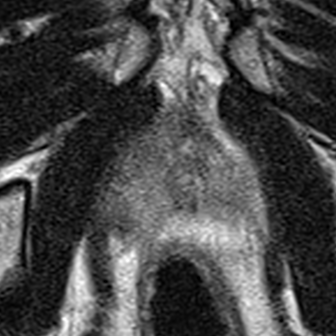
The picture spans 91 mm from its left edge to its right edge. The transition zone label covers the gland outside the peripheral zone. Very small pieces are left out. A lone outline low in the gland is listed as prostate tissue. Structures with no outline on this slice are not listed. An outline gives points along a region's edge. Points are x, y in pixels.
Prostate MRI, axial T2-weighted image. The slice passes through the prostate at the apex. Outlined prostate tissue: outline 168,131 199,134 224,151 237,185 221,210 192,216 144,194 138,161.